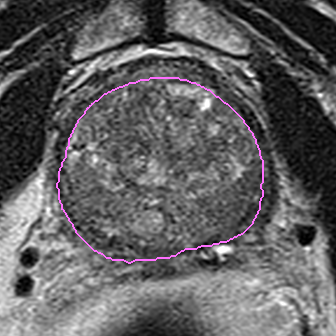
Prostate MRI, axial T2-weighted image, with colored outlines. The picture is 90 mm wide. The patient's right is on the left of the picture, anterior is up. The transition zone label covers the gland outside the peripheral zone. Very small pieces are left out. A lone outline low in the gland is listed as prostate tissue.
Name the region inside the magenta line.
The transition zone (TZ).